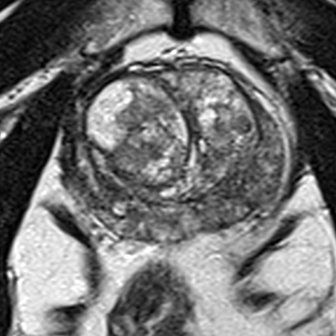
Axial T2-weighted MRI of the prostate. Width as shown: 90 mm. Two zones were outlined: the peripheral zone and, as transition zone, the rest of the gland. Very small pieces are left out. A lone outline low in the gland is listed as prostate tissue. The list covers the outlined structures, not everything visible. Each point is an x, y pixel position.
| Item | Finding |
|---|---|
| Level | mid-gland |
| Peripheral zone (PZ) | (177, 218) |
| Transition zone (TZ) | (176, 134) |